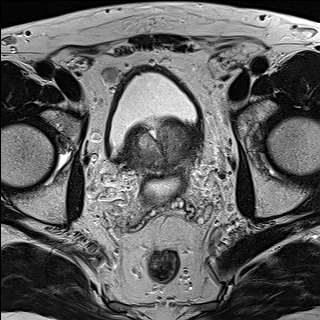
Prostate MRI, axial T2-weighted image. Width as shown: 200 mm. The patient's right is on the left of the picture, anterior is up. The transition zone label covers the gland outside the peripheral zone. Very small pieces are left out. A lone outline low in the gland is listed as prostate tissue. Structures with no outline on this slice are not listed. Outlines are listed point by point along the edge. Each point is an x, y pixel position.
Position of the transition zone (TZ): outline (169, 119) (186, 125) (192, 147) (171, 168) (147, 169) (135, 157) (135, 136) (144, 127) (153, 128).